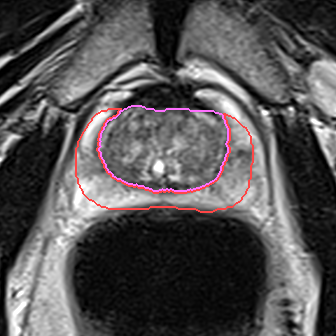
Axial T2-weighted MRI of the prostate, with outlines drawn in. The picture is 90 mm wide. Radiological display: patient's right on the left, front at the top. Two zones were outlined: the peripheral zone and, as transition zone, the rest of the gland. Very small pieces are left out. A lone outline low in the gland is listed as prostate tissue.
{"red": "peripheral zone (PZ)", "magenta": "transition zone (TZ)"}